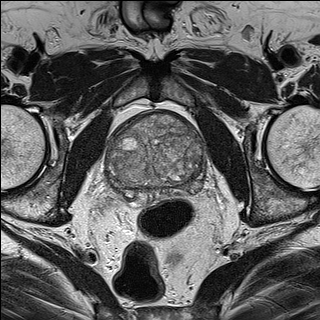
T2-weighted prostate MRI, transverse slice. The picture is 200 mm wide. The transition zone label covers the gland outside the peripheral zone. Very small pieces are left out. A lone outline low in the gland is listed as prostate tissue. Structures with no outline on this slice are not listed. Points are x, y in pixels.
Findings: Transition zone (TZ): (155, 150).